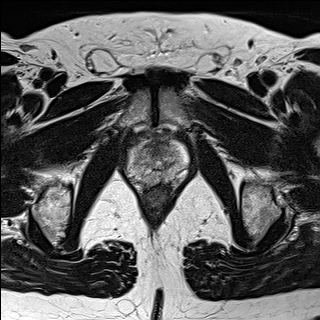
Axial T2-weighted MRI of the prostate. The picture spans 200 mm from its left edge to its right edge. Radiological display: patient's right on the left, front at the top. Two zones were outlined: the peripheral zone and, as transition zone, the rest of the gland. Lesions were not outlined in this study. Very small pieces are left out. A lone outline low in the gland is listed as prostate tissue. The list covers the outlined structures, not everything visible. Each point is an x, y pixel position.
- Level: apex.
- The peripheral zone is at (178, 170).
- The transition zone (TZ) is at (156, 154).
- About 35% of the gland's area here is transition zone.
- The peripheral zone has higher T2 signal than the transition zone.